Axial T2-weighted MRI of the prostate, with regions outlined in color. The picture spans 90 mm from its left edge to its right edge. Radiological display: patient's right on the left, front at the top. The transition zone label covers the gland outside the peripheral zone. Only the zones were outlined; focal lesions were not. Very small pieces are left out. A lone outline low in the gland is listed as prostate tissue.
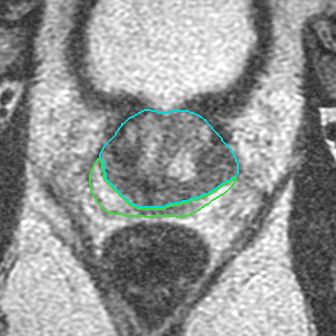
Outlines: Green: the peripheral zone. Outlined in cyan: the transition zone.
The slice passes through the prostate at the base. On this slice the prostate is 40 mm wide and 29 mm front to back. The peripheral zone is hyperintense to the transition zone.